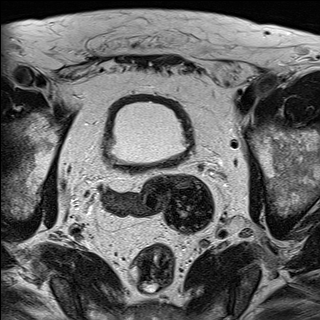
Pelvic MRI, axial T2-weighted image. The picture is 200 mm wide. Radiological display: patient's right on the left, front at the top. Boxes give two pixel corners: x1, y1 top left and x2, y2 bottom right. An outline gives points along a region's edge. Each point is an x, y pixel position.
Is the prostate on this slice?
The prostate is not on this slice. The slice is superior to the prostate base.